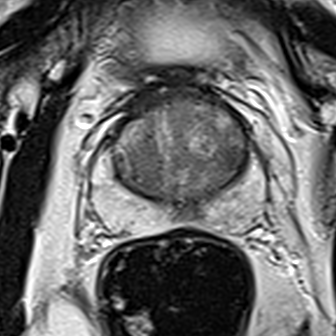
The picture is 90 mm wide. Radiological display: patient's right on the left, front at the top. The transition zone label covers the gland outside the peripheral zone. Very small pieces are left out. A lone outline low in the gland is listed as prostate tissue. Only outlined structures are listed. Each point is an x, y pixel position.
- Axial T2W image from a prostate MRI.
- This slice is at the mid-gland.
- The peripheral zone is at (236, 204).
- Transition zone: (185, 148).
- The transition zone makes up about 60% of the gland's cross-section.
- The peripheral zone is hyperintense to the transition zone.